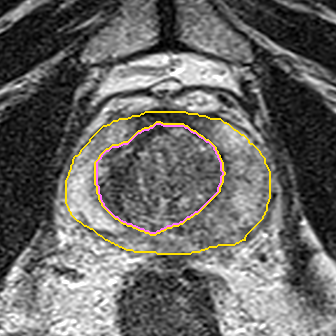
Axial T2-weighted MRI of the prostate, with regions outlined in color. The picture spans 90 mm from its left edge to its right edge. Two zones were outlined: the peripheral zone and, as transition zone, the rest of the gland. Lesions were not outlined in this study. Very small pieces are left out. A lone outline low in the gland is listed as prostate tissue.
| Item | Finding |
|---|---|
| Yellow | peripheral zone |
| Magenta | transition zone |
This slice is at the mid-gland. About 45% of the gland's area here is transition zone. The peripheral zone is hyperintense to the transition zone.